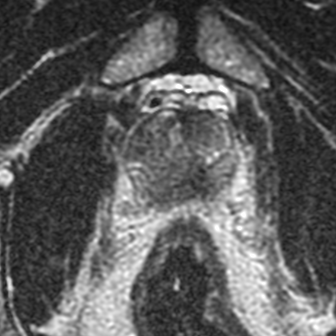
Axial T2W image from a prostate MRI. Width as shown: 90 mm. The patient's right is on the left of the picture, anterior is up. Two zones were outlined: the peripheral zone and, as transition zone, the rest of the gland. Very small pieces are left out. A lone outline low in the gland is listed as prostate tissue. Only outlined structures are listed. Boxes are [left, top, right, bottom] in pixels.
{"transition zone": "box [132, 112, 231, 198]"}